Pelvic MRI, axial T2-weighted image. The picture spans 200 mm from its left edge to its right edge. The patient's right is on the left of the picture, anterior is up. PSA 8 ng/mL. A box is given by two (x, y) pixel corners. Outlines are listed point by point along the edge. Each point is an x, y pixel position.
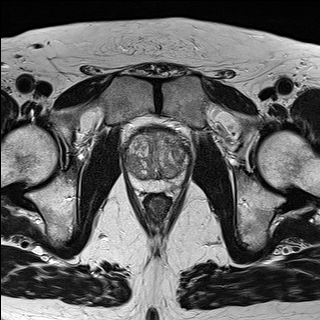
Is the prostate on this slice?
Yes.
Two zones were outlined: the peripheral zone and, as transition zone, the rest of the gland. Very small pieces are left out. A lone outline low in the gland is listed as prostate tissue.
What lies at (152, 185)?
The peripheral zone.
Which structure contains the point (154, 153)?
The transition zone (TZ).